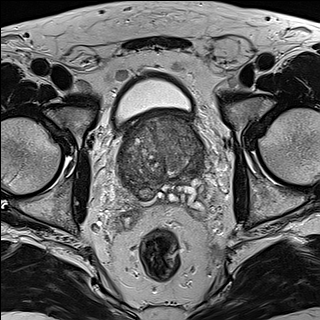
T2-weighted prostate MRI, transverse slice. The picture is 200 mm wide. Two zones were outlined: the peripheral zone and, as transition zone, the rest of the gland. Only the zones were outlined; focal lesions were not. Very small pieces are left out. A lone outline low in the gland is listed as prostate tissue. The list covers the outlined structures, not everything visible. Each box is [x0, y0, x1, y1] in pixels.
Position of the transition zone: box [120, 115, 203, 189].